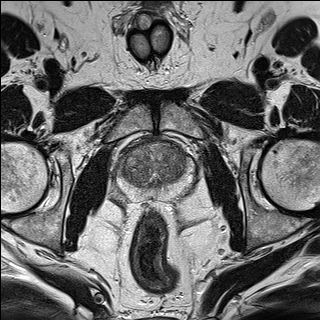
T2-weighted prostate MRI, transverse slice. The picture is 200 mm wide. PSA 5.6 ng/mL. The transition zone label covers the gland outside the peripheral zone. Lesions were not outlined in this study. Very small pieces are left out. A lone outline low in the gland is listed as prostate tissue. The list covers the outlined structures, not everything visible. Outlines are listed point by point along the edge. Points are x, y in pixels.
Findings: Level: mid-gland. The peripheral zone is at outline 185,154 194,163 194,178 189,188 180,197 171,201 153,199 135,201 129,199 120,190 117,180 118,169 121,174 131,184 138,187 152,187 175,181 183,171. Transition zone (TZ): outline 150,141 169,142 186,153 185,169 172,183 137,188 121,175 118,166 131,150. The gland measures 49 mm transverse by 37 mm anteroposterior on this slice. The transition zone makes up about 65% of the gland's cross-section. The peripheral zone is hyperintense to the transition zone.